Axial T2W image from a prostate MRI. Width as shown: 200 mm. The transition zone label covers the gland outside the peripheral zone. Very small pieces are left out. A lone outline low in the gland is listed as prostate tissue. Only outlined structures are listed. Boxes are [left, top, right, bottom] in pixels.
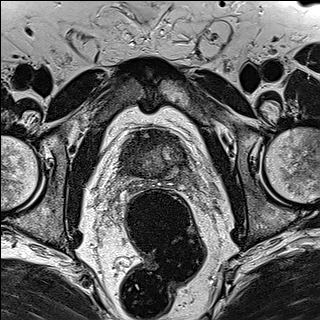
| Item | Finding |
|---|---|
| Level | base |
| Transition zone (TZ) | box [121, 134, 189, 180] |